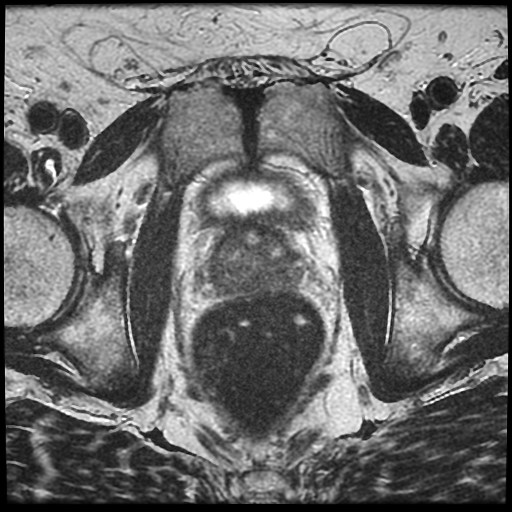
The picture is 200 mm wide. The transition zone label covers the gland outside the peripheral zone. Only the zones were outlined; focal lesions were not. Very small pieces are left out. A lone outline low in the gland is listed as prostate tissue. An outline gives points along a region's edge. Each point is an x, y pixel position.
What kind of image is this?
Axial T2W image from a prostate MRI.
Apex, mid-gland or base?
Base.
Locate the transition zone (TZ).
Outline 242,223 276,229 300,254 303,268 291,289 223,294 212,286 214,251.